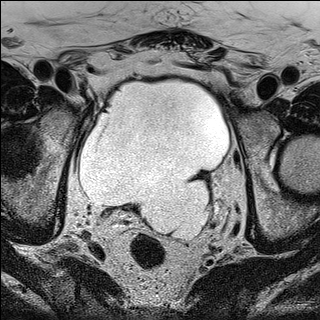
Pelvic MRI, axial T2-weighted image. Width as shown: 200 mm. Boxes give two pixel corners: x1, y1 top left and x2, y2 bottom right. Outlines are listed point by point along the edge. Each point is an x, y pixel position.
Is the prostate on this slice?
The prostate is not on this slice. The slice lies above the base of the gland.